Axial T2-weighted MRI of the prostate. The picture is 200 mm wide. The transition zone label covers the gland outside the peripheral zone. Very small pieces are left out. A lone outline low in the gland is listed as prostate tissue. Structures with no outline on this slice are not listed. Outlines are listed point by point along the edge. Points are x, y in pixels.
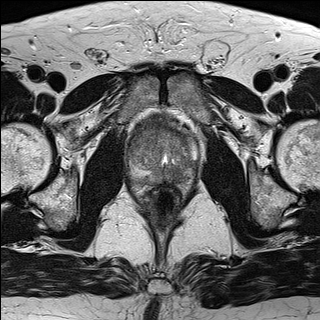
- The slice passes through the prostate at the apex.
- Position of the peripheral zone (PZ): outline 186,136 193,139 196,144 198,161 195,168 183,179 172,183 147,183 138,179 130,170 127,163 127,152 132,144 132,154 135,160 143,167 165,169 179,166 185,161 190,150.
- Transition zone (TZ): outline 150,124 174,125 187,136 191,151 183,165 151,170 134,161 132,140.
- On this slice the prostate is 44 mm wide and 36 mm front to back.
- About 65% of the gland's area here is transition zone.